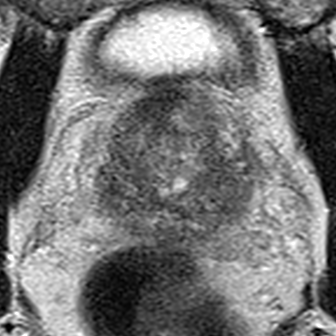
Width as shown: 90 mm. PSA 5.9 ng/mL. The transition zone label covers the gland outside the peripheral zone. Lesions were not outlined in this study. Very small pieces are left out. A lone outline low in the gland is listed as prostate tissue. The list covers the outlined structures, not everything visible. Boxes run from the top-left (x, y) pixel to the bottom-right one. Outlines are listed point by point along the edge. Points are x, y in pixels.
Axial T2W image from a prostate MRI. Level: base. The peripheral zone (PZ) is at outline 216,112 239,131 251,159 253,192 232,218 203,235 150,239 120,232 88,212 80,199 76,172 85,147 108,121 113,122 113,133 106,148 106,168 113,189 126,204 142,211 175,211 202,200 220,182 231,159. Transition zone: box (106, 93) to (231, 211). The gland measures 48 mm transverse by 39 mm anteroposterior on this slice. The transition zone makes up about 60% of the gland's cross-section.